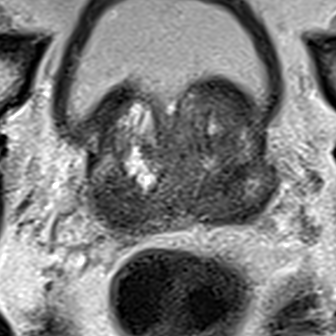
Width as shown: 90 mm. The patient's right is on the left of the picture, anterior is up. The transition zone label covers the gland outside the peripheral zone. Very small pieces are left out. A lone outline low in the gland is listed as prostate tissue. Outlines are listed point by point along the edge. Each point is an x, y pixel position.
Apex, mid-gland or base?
Base.
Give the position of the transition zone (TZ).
Outline (198, 92) (241, 105) (265, 149) (268, 197) (235, 225) (111, 221) (92, 192) (92, 158) (111, 118) (138, 99) (171, 111).
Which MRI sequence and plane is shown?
Axial T2W image from a prostate MRI.